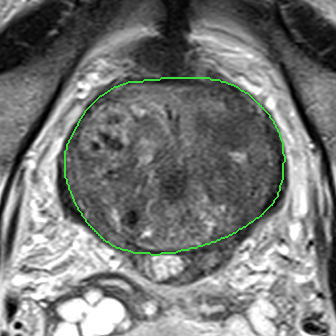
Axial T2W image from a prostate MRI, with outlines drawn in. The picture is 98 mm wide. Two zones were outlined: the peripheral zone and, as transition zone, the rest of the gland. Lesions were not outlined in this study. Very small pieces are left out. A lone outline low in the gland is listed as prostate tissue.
The green line outlines the transition zone.